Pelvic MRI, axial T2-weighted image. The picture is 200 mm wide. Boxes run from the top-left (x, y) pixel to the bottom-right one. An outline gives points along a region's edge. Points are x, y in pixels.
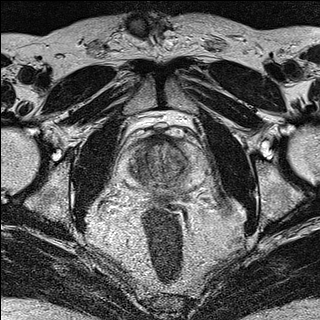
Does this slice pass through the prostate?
Yes.
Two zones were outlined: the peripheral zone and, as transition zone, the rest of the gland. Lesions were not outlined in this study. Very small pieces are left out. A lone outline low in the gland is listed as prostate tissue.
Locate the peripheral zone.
Outline 151,139 130,162 131,172 138,182 151,189 164,190 184,171 187,166 187,161 180,150 171,141 177,140 194,145 202,154 206,174 201,184 191,191 177,195 161,195 139,191 128,185 120,172 120,163 130,148 138,142.
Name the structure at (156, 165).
The transition zone (TZ).
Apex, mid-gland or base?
Mid-gland.